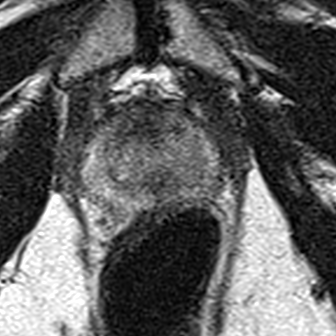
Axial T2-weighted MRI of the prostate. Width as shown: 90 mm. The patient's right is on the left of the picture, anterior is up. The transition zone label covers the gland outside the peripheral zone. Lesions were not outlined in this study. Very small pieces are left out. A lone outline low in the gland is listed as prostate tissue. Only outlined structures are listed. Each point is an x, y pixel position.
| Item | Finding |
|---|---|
| Peripheral zone (PZ) | (92, 171) |
| Transition zone | (149, 143) |
| Gland size | 39 x 29 mm (transverse x anteroposterior) |
| Transition zone share | about 50% of the gland's area |